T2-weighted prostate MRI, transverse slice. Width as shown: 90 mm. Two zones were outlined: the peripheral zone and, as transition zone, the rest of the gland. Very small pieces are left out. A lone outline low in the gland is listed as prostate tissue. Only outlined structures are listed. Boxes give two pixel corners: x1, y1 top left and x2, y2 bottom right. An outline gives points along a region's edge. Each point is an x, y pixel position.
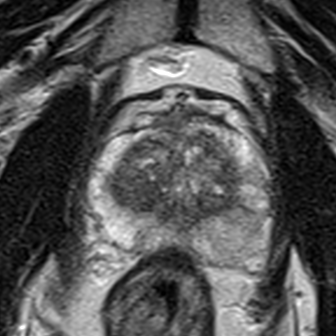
Position of the peripheral zone: outline 192,114 211,116 244,135 268,172 271,206 264,232 259,244 235,263 197,261 167,247 136,249 117,244 105,232 91,199 91,166 101,149 122,133 153,128 154,137 135,146 119,165 112,191 128,205 178,231 225,207 238,189 236,165 213,137 192,128. Position of the transition zone (TZ): box x1=112 y1=115 x2=238 y2=231. The gland measures 48 mm transverse by 40 mm anteroposterior on this slice. The peripheral zone has higher T2 signal than the transition zone.